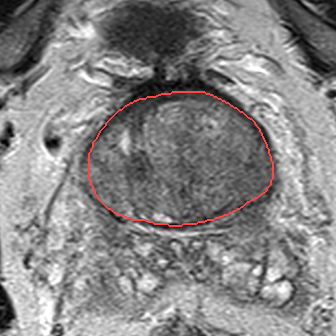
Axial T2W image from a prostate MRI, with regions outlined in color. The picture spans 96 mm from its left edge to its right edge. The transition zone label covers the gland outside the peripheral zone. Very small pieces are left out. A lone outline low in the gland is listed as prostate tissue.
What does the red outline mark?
The transition zone.